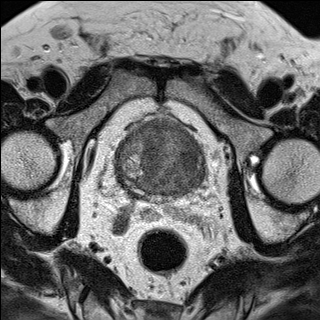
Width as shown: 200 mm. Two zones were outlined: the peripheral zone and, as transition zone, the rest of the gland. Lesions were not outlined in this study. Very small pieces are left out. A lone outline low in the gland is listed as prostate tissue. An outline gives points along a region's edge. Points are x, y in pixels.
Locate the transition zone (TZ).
Outline (154, 116) (173, 117) (191, 128) (203, 154) (204, 170) (193, 186) (169, 195) (139, 190) (115, 167) (117, 151) (126, 135).
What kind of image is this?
T2-weighted prostate MRI, transverse slice.
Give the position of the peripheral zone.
Outline (116, 171) (127, 177) (140, 190) (155, 195) (168, 195) (181, 191) (192, 186) (203, 172) (203, 176) (199, 185) (192, 191) (173, 199) (154, 202) (144, 200) (130, 193) (123, 186).